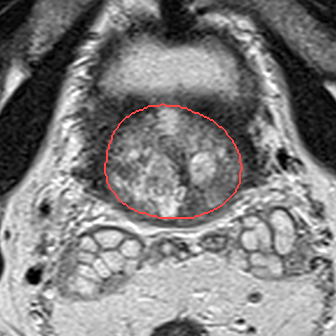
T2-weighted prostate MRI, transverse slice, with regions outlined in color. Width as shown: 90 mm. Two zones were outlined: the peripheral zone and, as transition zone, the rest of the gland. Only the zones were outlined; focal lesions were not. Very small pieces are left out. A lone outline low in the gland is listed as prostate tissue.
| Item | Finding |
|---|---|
| Red | transition zone |
Level: base.